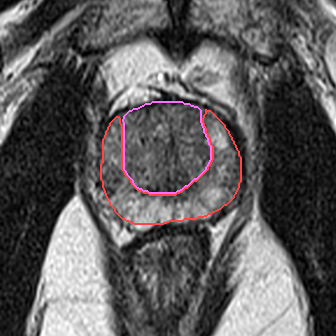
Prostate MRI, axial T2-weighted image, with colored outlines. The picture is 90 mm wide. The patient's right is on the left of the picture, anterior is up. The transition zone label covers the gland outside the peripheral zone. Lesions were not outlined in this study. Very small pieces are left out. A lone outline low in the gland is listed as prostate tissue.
{"red": "peripheral zone (PZ)", "magenta": "transition zone (TZ)"}